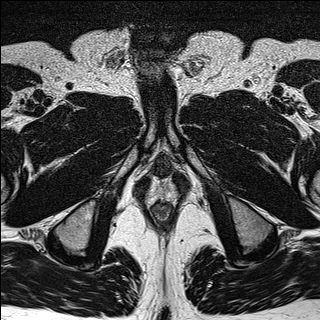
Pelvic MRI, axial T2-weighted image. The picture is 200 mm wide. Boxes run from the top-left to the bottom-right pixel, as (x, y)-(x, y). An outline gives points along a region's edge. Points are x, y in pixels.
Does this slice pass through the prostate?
The prostate is not on this slice. The slice lies below the apex of the gland.